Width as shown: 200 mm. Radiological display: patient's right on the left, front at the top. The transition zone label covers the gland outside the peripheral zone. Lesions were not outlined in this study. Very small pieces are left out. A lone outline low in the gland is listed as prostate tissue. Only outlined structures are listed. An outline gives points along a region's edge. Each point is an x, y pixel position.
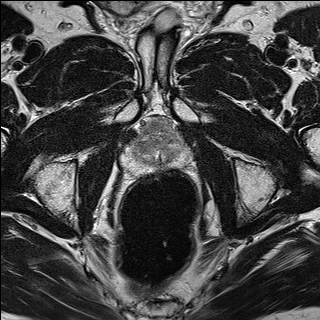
- Axial T2W image from a prostate MRI.
- This slice is at the apex.
- The peripheral zone is at outline 131,142 132,149 138,158 147,165 152,167 160,167 173,160 180,152 183,144 191,149 193,153 193,158 191,162 182,169 176,168 160,169 150,172 143,176 135,176 128,172 121,162 121,157.
- The transition zone is at outline 152,122 167,124 185,143 178,156 161,168 143,163 130,147 134,137.
- The peripheral zone has higher T2 signal than the transition zone.